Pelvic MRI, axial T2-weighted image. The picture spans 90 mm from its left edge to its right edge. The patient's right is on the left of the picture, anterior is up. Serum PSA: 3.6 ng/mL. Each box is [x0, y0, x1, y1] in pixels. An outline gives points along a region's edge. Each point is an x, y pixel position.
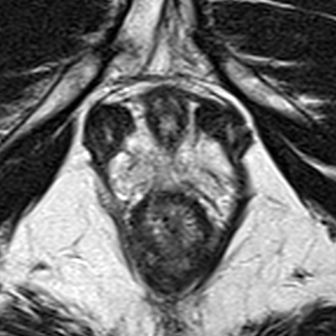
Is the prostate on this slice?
This slice does not pass through the prostate. The slice is inferior to the prostate apex.